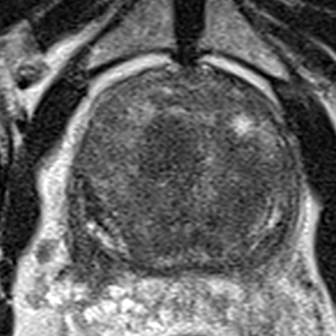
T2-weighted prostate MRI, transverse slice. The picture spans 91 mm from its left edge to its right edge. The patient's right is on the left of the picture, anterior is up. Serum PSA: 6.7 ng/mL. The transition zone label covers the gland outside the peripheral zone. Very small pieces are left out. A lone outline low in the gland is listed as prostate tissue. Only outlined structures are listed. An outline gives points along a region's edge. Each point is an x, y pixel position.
{"transition zone": "outline 167,67 227,74 268,100 291,138 286,225 268,251 234,268 192,275 134,268 91,238 79,211 74,177 95,113 122,86"}